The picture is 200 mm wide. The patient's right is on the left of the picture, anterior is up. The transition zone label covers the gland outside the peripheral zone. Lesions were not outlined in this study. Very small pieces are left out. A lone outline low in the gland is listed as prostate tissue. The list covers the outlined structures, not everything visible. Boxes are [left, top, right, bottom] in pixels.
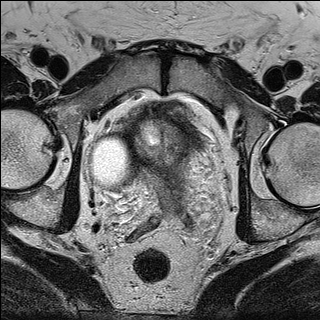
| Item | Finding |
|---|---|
| Study | Axial T2W image from a prostate MRI |
| Level | base |
| Transition zone | box [136, 120, 186, 164] |